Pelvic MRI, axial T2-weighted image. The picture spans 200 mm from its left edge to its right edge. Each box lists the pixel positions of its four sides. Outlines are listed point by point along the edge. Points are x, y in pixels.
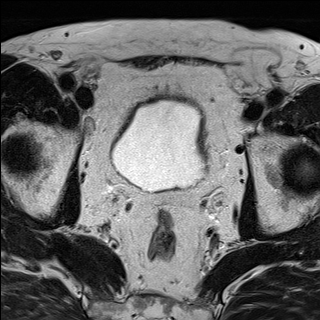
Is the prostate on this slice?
No. The slice is superior to the prostate base.